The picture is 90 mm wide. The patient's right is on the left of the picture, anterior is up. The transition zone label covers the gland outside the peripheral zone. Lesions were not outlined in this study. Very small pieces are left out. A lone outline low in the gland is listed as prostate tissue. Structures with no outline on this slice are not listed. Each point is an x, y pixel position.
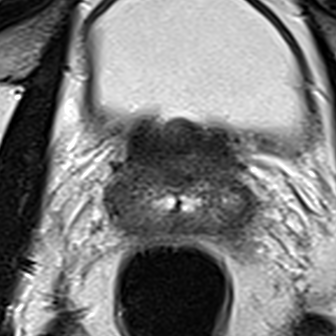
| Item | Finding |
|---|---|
| Study | T2-weighted prostate MRI, transverse slice |
| Level | base |
| Peripheral zone | (193, 213) |
| Transition zone (TZ) | (149, 180) |
| Gland size | 34 x 19 mm (transverse x anteroposterior) |